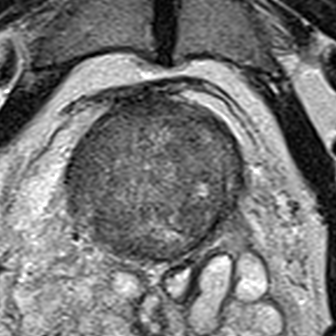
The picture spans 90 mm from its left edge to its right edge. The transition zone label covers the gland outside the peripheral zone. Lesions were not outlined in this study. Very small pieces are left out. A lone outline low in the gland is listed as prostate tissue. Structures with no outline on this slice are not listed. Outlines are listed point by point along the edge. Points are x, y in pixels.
Axial T2W image from a prostate MRI. Transition zone (TZ): outline (146, 95) (181, 98) (220, 118) (244, 159) (222, 226) (173, 258) (114, 246) (85, 222) (70, 190) (85, 134) (113, 108).